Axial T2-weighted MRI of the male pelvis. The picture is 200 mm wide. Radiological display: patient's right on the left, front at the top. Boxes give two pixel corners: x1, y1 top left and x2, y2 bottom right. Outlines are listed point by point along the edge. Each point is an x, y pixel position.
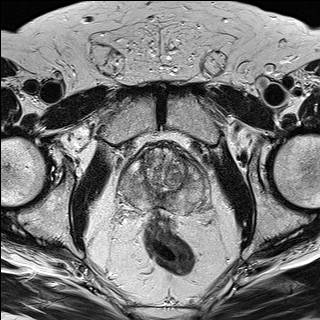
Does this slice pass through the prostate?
Yes.
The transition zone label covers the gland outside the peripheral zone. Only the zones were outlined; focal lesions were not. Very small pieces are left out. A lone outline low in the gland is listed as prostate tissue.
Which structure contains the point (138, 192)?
The peripheral zone.
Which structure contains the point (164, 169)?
The transition zone.
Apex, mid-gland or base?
Mid-gland.